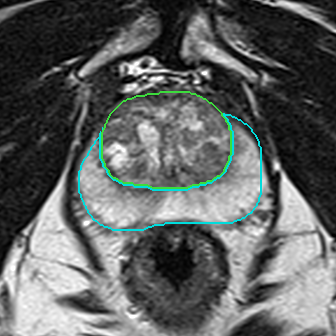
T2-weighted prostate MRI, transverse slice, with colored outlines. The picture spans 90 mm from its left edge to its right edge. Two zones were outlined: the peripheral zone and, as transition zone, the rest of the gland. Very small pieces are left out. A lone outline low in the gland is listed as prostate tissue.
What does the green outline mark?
The transition zone.
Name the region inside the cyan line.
The peripheral zone.
The gland measures 49 mm transverse by 38 mm anteroposterior on this slice. About 50% of the gland's area here is transition zone. The peripheral zone is hyperintense to the transition zone.